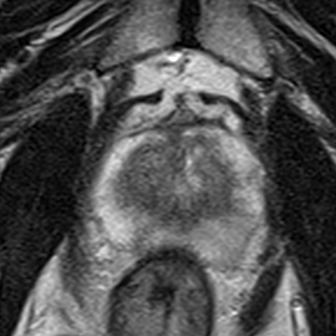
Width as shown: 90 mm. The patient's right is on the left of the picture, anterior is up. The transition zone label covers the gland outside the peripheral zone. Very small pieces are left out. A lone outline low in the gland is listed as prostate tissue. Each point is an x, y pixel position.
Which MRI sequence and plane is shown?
T2-weighted prostate MRI, transverse slice.
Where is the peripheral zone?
(223, 239).
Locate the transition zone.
(180, 182).